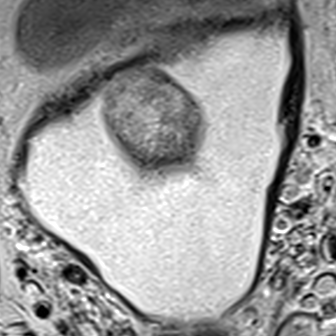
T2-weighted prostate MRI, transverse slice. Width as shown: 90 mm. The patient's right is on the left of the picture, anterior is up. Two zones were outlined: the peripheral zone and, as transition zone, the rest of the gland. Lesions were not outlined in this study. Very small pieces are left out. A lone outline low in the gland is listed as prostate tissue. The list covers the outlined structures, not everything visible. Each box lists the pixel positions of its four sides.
- This slice is at the base.
- Transition zone (TZ): box left=105, top=72, right=193, bottom=161.